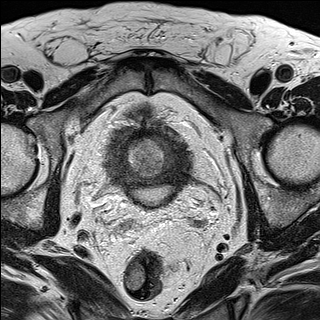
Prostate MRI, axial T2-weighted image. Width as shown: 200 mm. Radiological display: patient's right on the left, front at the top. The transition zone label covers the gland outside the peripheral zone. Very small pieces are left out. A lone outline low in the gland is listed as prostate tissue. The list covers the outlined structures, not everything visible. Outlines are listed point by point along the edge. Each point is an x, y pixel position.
Position of the transition zone: outline 142,138 156,142 165,153 162,169 150,179 136,175 127,162 131,146.